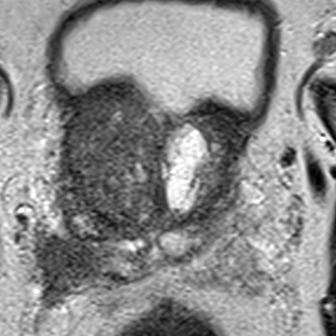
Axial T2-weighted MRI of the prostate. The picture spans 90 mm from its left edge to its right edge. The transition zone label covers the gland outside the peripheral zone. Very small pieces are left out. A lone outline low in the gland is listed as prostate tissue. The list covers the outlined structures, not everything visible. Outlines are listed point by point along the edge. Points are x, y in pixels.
{"transition zone (TZ)": "outline 111,92 213,115 227,127 232,168 209,210 155,232 120,229 94,210 71,172 66,141 74,117"}